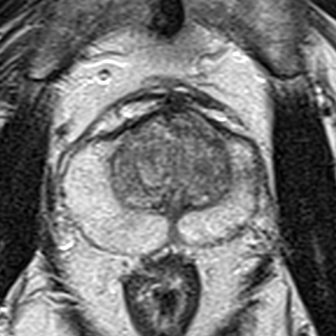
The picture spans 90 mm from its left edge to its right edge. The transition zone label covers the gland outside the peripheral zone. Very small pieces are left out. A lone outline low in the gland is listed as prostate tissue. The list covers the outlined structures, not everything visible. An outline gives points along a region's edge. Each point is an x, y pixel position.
- T2-weighted prostate MRI, transverse slice.
- Level: mid-gland.
- Position of the peripheral zone: outline (230, 132) (254, 147) (263, 181) (259, 207) (238, 235) (217, 245) (173, 243) (144, 257) (118, 257) (82, 237) (62, 183) (80, 147) (121, 135) (113, 163) (120, 197) (137, 207) (181, 208) (206, 205) (226, 190).
- The transition zone is at outline (155, 113) (196, 113) (228, 130) (225, 194) (182, 210) (119, 199) (111, 162) (121, 132).
- On this slice the prostate is 53 mm wide and 38 mm front to back.
- The transition zone makes up about 45% of the gland's cross-section.
- The peripheral zone is hyperintense to the transition zone.